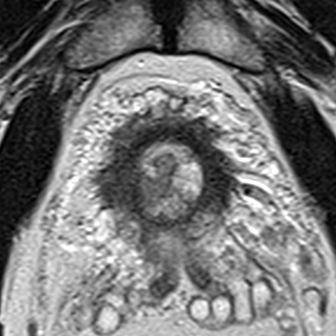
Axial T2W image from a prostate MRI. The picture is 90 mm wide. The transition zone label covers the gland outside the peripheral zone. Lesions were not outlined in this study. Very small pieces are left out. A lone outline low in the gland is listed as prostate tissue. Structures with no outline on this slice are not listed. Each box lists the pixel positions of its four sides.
Level: base. Transition zone: box left=131, top=137, right=206, bottom=219.